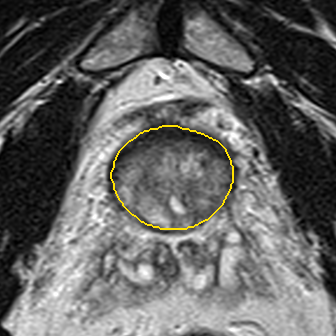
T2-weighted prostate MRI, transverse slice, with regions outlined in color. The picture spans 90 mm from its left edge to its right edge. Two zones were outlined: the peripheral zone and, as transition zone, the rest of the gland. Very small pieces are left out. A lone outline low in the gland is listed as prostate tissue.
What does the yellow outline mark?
The transition zone (TZ).